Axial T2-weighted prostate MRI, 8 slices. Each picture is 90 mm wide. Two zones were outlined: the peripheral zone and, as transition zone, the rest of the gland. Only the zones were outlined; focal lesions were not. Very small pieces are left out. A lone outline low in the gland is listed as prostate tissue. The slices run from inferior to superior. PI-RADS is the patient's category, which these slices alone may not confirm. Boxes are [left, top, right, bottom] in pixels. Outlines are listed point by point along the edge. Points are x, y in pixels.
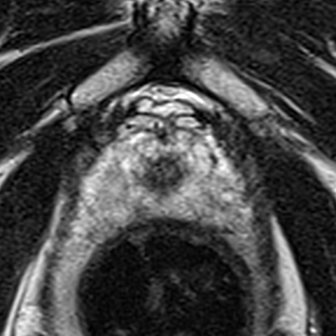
Picture 1, apex. The peripheral zone (PZ) is at box [79, 127, 238, 229].
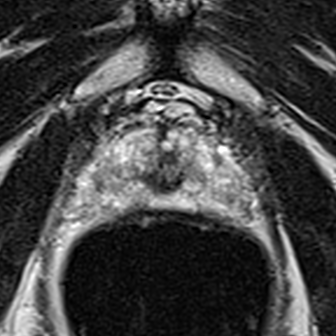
Picture 2, apex. The peripheral zone (PZ) is at box [89, 129, 245, 215].
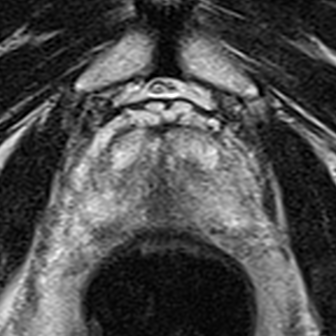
Picture 3, mid-gland. Position of the peripheral zone (PZ): box [82, 127, 252, 231].
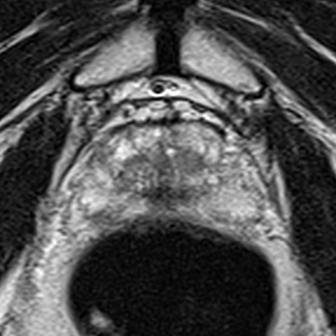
Picture 4, mid-gland. Position of the peripheral zone (PZ): box [77, 120, 264, 222].
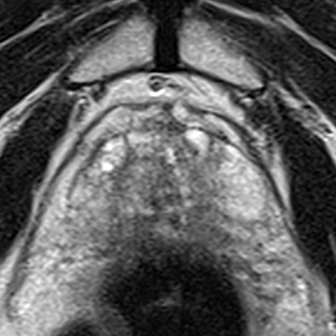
Picture 5, mid-gland. The peripheral zone (PZ) is at box [68, 129, 266, 246].
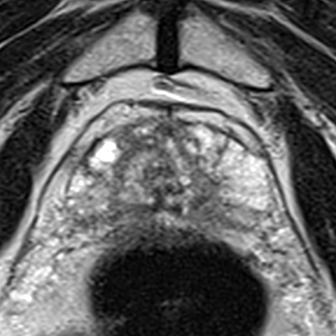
Picture 6, mid-gland. The peripheral zone (PZ) is at outline 140,120 149,123 114,179 122,203 199,211 215,201 214,186 182,149 182,132 194,122 219,129 268,171 271,213 266,226 242,239 115,234 75,217 68,183 79,163 105,134.
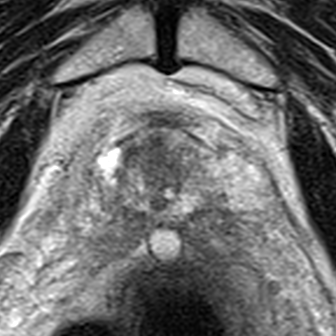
Picture 7, base. Peripheral zone (PZ): right part outline 104,151 96,172 101,196 120,217 137,225 151,225 128,239 104,241 93,238 87,234 77,214 77,181 87,164; left part outline 223,152 236,152 259,169 264,180 259,217 244,234 228,241 196,239 168,229 208,209 215,194 213,155.
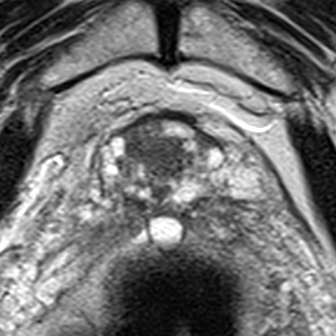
Picture 8, base. Position of the transition zone: box [93, 117, 224, 220].
Largest cross-section: about 54 x 33 mm (transverse x anteroposterior). About 35% of the outlined gland is transition zone. Assessment category: PI-RADS 2 (clinically significant cancer unlikely).